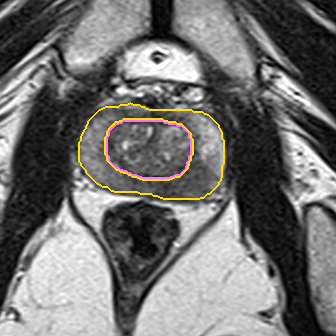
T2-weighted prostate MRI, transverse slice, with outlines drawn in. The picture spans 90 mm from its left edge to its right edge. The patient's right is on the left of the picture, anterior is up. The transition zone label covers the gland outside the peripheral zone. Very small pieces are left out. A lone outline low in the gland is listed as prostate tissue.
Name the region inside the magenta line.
The transition zone.
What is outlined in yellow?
The peripheral zone (PZ).
Level: mid-gland.